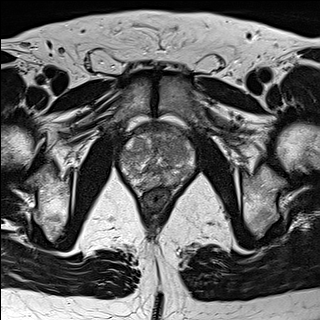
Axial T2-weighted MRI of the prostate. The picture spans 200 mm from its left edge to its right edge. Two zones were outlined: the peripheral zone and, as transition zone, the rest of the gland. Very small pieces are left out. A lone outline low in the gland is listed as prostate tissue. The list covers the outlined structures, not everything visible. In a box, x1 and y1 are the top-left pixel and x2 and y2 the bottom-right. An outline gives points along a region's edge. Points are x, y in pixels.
Findings: The peripheral zone (PZ) is at outline 188,139 196,151 197,163 192,175 183,183 141,188 132,184 125,176 122,170 121,159 131,168 139,172 179,168 183,165 187,157 183,145. Position of the transition zone (TZ): box x1=120 y1=129 x2=188 y2=172. The gland measures 48 mm transverse by 37 mm anteroposterior on this slice.